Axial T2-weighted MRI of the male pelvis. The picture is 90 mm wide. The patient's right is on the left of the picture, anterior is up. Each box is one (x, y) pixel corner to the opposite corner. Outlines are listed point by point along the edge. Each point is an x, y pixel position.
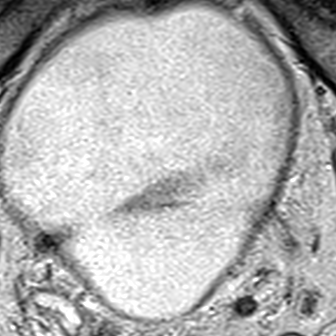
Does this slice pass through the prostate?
The prostate is not on this slice. The slice lies above the base of the gland.